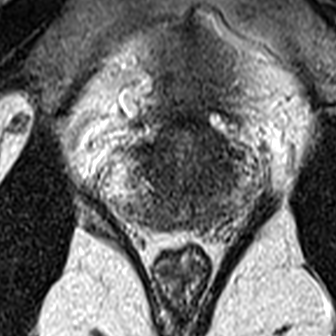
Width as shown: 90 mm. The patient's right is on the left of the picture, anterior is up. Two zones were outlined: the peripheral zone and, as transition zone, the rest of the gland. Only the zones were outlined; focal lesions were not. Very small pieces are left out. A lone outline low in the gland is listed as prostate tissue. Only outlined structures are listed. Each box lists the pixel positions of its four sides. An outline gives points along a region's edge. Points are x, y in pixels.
{"study": "Prostate MRI, axial T2-weighted image", "peripheral zone (PZ)": "outline (231, 152) (242, 169) (242, 197) (219, 225) (207, 230) (173, 235) (140, 227) (126, 216) (112, 194) (112, 167) (130, 152) (154, 186) (181, 195) (210, 195) (220, 190) (231, 174)", "transition zone": "box left=131, top=130, right=231, bottom=195", "gland size": "36 x 28 mm (transverse x anteroposterior)", "peripheral zone signal": "hyperintense to the transition zone"}